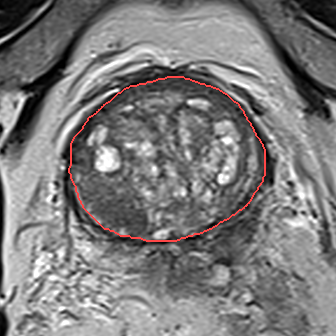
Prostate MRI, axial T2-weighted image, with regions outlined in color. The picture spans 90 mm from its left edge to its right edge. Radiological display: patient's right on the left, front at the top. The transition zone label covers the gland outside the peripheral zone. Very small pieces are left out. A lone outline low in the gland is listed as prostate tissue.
The red line outlines the transition zone (TZ).